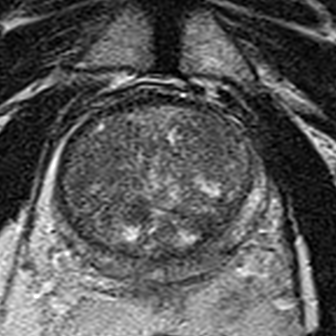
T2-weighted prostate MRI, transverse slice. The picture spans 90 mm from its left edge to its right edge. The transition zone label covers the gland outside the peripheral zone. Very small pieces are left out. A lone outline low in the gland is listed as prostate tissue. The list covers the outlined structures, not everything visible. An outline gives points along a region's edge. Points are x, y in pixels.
- Level: mid-gland.
- The peripheral zone is at outline (254, 154) (263, 161) (268, 180) (265, 209) (251, 232) (221, 260) (204, 270) (171, 277) (128, 277) (105, 270) (74, 246) (60, 220) (58, 184) (62, 181) (69, 214) (95, 240) (140, 254) (178, 254) (220, 232) (235, 217) (249, 191).
- The transition zone (TZ) is at outline (137, 106) (208, 110) (255, 149) (252, 185) (236, 219) (179, 256) (102, 245) (66, 209) (59, 176) (75, 135) (100, 115).
- The gland measures 56 mm transverse by 46 mm anteroposterior on this slice.
- About 80% of the gland's area here is transition zone.